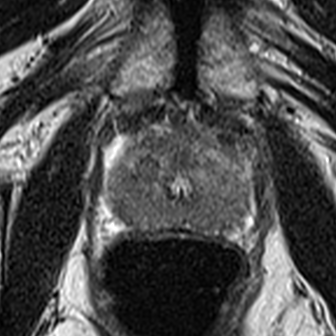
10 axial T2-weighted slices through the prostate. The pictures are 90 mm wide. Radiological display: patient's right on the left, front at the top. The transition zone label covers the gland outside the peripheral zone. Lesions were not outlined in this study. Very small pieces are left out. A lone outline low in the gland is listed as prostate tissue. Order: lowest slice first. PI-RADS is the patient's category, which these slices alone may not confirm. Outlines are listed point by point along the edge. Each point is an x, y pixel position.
Picture 1, apex. Position of the transition zone: outline 166,134 209,136 219,141 242,170 211,164 199,176 188,199 173,199 133,168 127,154 134,145.
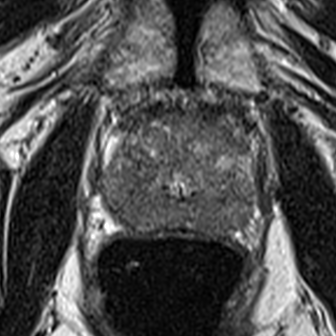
Picture 2, apex. The transition zone is at outline 163,112 210,119 234,139 243,164 207,195 166,197 114,154 140,121.
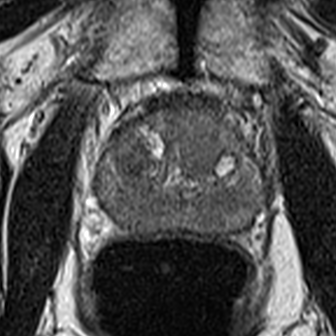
Picture 3, mid-gland. Transition zone: outline 162,108 211,113 251,148 244,174 220,198 159,203 119,176 112,136.
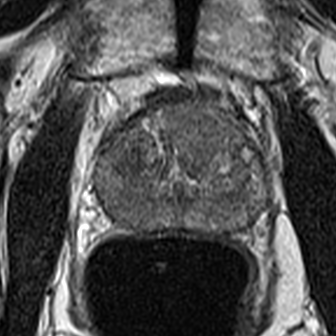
Picture 4, mid-gland. Position of the transition zone: outline 175,98 216,102 255,133 261,150 243,186 173,202 138,193 113,173 100,151 116,130.
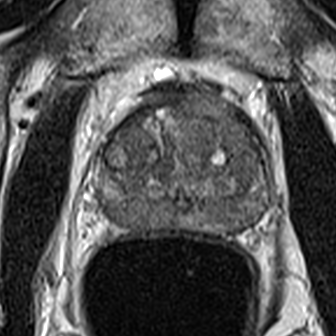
Picture 5, mid-gland. The transition zone is at outline 192,93 213,95 245,120 264,157 258,176 244,192 198,202 131,192 104,161 112,134 136,110.
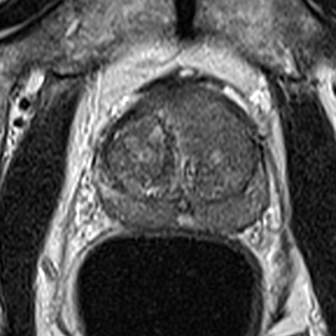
Picture 6, mid-gland. Position of the transition zone: outline 183,87 234,105 260,137 263,161 234,198 159,206 126,193 104,166 101,150 130,112.
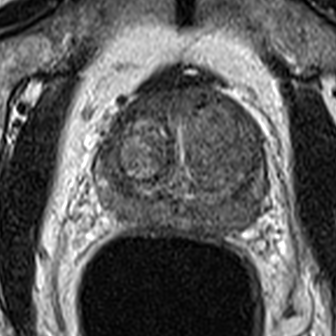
Picture 7, mid-gland. The transition zone is at outline 164,88 206,88 255,125 262,168 242,193 200,205 136,200 117,187 99,151 138,98.
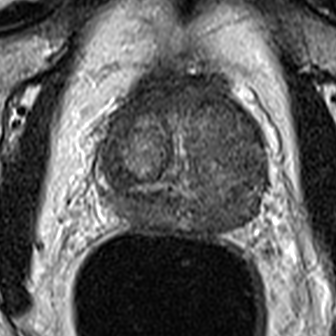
Picture 8. The transition zone is at outline 144,88 225,97 261,138 261,173 209,203 118,194 102,148.
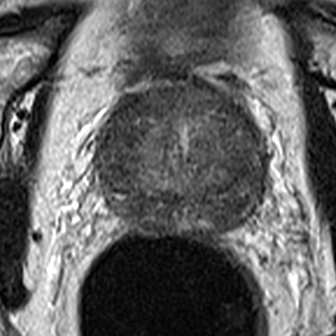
Picture 9. The transition zone is at outline 176,87 207,90 260,143 239,180 202,203 139,191 116,172 105,141 125,107.
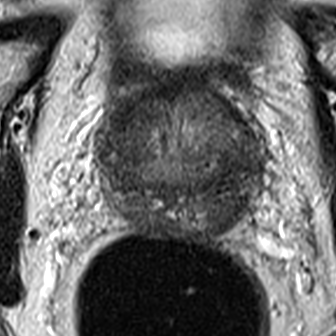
Picture 10. Transition zone: outline 167,88 208,95 243,122 236,164 202,193 130,181 106,143 126,109.
At its widest the gland measures about 46 mm transverse by 39 mm anteroposterior. The transition zone accounts for about 65% of the outlined gland volume. The peripheral zone accounts for about 35% of the outlined gland volume. PI-RADS 3: equivocal for clinically significant cancer.